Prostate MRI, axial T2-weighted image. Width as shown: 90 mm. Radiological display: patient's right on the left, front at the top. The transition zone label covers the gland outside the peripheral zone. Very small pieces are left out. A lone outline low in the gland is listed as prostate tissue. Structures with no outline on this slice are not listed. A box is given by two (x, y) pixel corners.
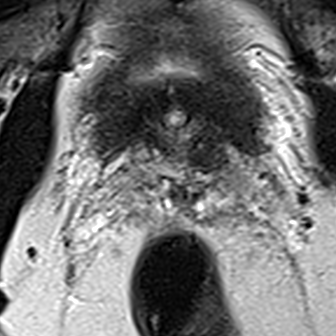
The slice passes through the prostate at the base. Transition zone: box (142, 107)-(212, 158).